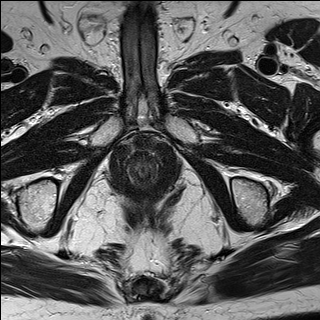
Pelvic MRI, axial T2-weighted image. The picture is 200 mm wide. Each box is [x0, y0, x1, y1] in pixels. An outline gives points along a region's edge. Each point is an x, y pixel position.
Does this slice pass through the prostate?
This slice does not pass through the prostate. The slice lies below the apex of the gland.